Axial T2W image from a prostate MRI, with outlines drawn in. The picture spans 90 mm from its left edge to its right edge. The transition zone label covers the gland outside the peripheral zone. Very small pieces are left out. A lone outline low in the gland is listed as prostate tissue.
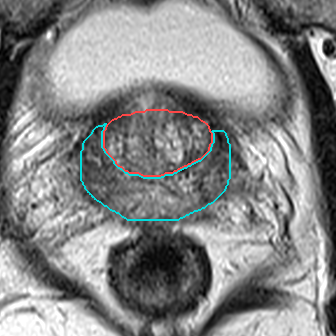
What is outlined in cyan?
The peripheral zone (PZ).
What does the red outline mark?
The transition zone.
This slice is at the base. The gland measures 41 mm transverse by 30 mm anteroposterior on this slice. About 40% of the gland's area here is transition zone.